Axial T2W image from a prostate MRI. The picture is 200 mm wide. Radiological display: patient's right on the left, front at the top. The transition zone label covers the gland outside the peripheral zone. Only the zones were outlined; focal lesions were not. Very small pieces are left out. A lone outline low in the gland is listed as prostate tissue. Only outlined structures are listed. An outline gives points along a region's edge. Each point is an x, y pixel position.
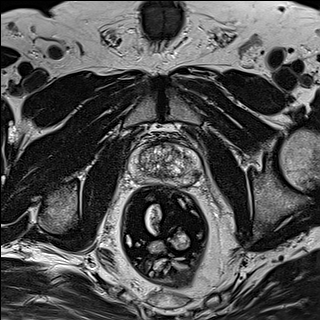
{"level": "mid-gland", "peripheral zone (PZ)": "outline (159, 141) (148, 146) (141, 152) (138, 159) (139, 167) (145, 173) (153, 177) (165, 180) (174, 179) (185, 174) (189, 166) (189, 162) (185, 155) (179, 149) (170, 143) (174, 143) (190, 149) (198, 156) (201, 170) (199, 176) (195, 181) (190, 184) (180, 186) (158, 183) (143, 183) (137, 181) (131, 175) (128, 168) (128, 159) (131, 153) (140, 145)", "transition zone (TZ)": "outline (161, 140) (186, 153) (190, 161) (187, 175) (164, 181) (138, 168) (140, 151)", "gland size": "46 x 28 mm (transverse x anteroposterior)", "transition zone share": "about 55% of the gland's area", "peripheral zone signal": "hyperintense to the transition zone"}